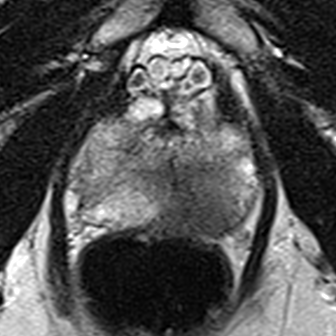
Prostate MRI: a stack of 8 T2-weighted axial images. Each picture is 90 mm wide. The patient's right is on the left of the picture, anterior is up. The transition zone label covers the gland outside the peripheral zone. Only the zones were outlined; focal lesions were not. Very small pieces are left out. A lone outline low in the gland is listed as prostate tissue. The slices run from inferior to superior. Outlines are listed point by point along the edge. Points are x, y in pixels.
Picture 1, apex. Position of the transition zone (TZ): outline 155,122 177,122 207,143 214,164 200,181 150,191 128,176 130,149.
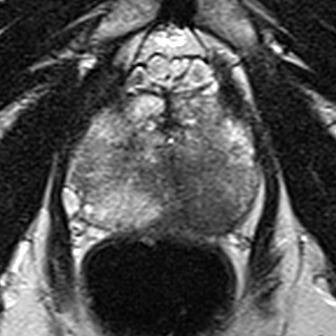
Picture 2, mid-gland. Position of the transition zone (TZ): outline 160,117 208,129 223,149 211,185 175,205 134,189 123,173 128,142.
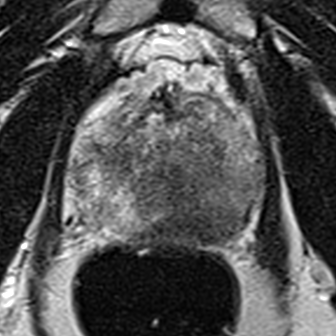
Picture 3, mid-gland. The transition zone (TZ) is at outline 157,94 177,94 223,156 223,182 195,203 143,208 118,189 114,151.
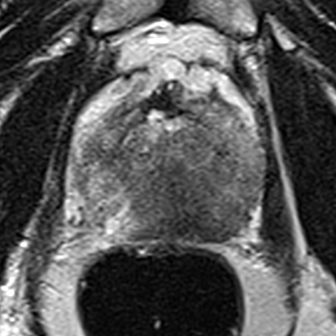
Picture 4, mid-gland. The transition zone (TZ) is at outline 162,90 181,91 182,106 231,151 231,186 207,204 152,206 115,181 117,145.
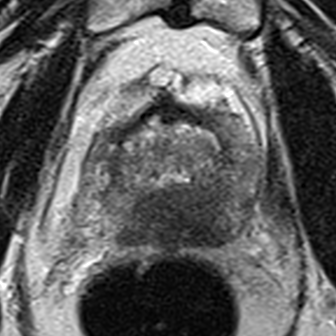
Picture 5, mid-gland. Position of the transition zone (TZ): outline 164,93 209,113 231,178 200,203 145,212 116,193 111,166 125,129.
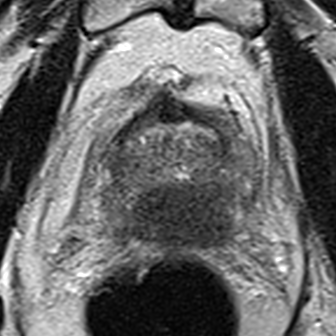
Picture 6, mid-gland. The transition zone (TZ) is at outline 165,91 228,121 235,168 218,202 182,219 138,212 109,171 121,132.
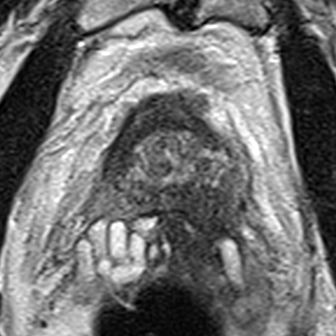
Picture 7, base. Transition zone (TZ): outline 160,123 218,137 233,158 231,179 214,192 142,185 129,149.
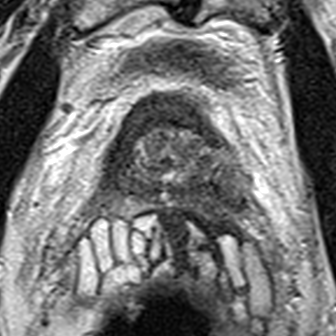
Picture 8, base. Transition zone (TZ): outline 152,122 190,126 211,139 216,159 212,189 169,196 130,176 125,147 143,124.
At its widest the gland measures about 52 mm transverse by 41 mm anteroposterior. The transition zone accounts for about 35% of the outlined gland volume.